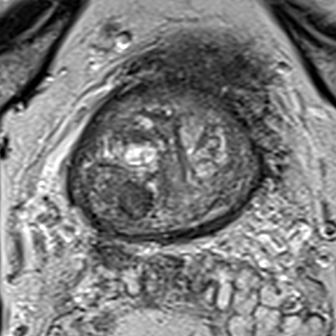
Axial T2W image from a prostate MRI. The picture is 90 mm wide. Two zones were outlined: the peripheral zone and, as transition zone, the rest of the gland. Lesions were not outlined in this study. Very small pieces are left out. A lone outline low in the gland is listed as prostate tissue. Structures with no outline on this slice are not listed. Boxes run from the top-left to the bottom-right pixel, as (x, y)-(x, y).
- The transition zone (TZ) is at box (70, 81)-(262, 235).